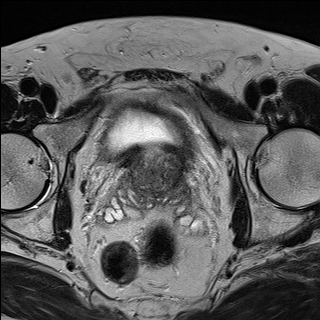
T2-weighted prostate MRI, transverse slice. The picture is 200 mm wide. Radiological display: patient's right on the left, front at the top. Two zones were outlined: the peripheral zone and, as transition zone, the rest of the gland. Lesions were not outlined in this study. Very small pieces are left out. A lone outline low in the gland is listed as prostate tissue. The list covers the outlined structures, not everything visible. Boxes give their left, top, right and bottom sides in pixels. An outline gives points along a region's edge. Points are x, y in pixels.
This slice is at the base. Position of the peripheral zone (PZ): outline (128, 174) (131, 178) (132, 179) (134, 179) (134, 181) (139, 186) (145, 190) (147, 191) (150, 191) (151, 192) (159, 192) (160, 191) (165, 191) (167, 190) (181, 177) (181, 179) (177, 185) (167, 193) (162, 195) (159, 195) (158, 196) (150, 196) (149, 195) (146, 195) (145, 194) (142, 194) (137, 192) (131, 186) (129, 181) (129, 177). The transition zone is at box left=129, top=147, right=179, bottom=192. On this slice the prostate is 33 mm wide and 31 mm front to back. About 90% of the gland's area here is transition zone.